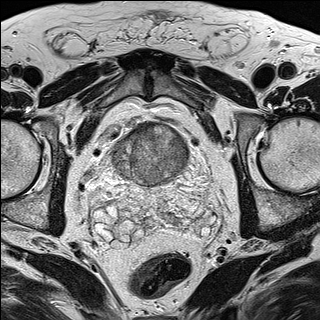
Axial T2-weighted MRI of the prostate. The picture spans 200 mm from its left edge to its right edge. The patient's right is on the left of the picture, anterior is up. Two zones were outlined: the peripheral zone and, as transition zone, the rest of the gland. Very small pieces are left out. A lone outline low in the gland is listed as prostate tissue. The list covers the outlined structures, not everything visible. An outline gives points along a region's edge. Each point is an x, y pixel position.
Findings: Transition zone: outline 162,126 173,129 185,143 188,151 185,166 175,175 151,185 124,177 114,162 116,146 140,129.